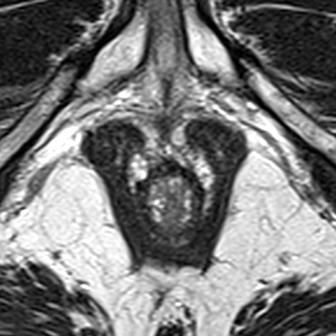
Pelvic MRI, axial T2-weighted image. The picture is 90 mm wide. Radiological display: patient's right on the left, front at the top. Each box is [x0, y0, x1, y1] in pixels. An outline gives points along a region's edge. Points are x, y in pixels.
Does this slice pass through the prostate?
This slice does not pass through the prostate. The slice is inferior to the prostate apex.